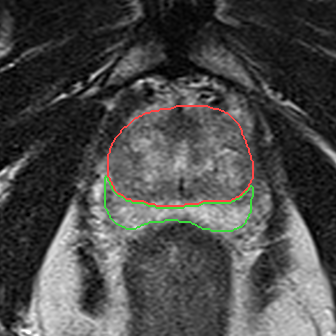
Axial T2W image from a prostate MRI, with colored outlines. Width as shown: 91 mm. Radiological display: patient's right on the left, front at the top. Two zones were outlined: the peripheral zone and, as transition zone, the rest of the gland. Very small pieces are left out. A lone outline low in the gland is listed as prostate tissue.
- The green line outlines the peripheral zone.
- Outlined in red: the transition zone (TZ).
This slice is at the apex. The gland measures 41 mm transverse by 34 mm anteroposterior on this slice. The peripheral zone is hyperintense to the transition zone.